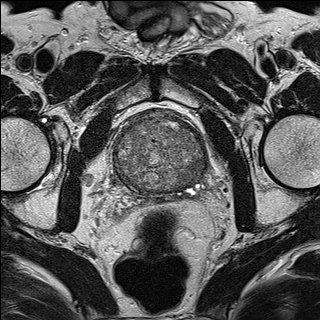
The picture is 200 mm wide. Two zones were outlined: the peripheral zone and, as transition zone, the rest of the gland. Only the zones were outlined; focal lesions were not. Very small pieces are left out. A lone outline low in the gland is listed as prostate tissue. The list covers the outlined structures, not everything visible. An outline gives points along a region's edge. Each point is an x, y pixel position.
Axial T2-weighted MRI of the prostate. The transition zone (TZ) is at outline 151,117 172,118 198,139 205,162 190,187 143,194 119,180 113,156 120,137 132,124.